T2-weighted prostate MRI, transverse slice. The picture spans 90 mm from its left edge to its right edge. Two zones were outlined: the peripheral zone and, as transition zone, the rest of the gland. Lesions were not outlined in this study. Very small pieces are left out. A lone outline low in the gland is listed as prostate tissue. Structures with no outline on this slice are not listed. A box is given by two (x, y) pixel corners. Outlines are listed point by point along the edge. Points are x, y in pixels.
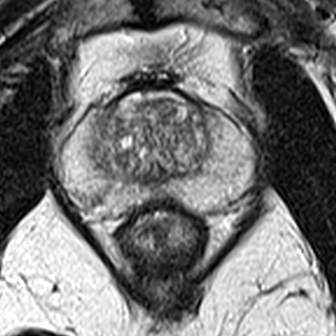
This slice is at the mid-gland. Position of the peripheral zone: outline (192, 95) (222, 109) (250, 133) (255, 143) (255, 171) (233, 200) (219, 209) (194, 212) (164, 196) (123, 214) (97, 214) (71, 193) (63, 176) (64, 146) (80, 119) (111, 100) (96, 127) (94, 145) (112, 172) (131, 179) (157, 179) (193, 169) (208, 152) (210, 131) (203, 110). The transition zone is at box (94, 88)-(210, 179). The transition zone makes up about 45% of the gland's cross-section. The peripheral zone is hyperintense to the transition zone.